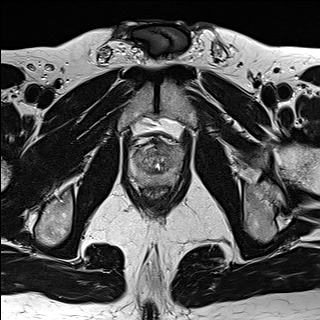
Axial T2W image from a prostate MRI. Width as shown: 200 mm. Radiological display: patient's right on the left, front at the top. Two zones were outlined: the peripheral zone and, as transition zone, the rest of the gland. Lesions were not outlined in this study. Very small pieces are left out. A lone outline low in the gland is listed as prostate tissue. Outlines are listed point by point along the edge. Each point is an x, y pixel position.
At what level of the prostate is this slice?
Apex.
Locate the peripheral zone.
Outline 137,151 140,154 136,157 134,161 134,164 143,172 151,176 154,176 157,174 165,174 169,172 174,165 173,156 177,153 178,167 173,179 168,183 157,184 149,184 138,180 134,174 130,172 129,169 129,160 132,159.
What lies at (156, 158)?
The transition zone (TZ).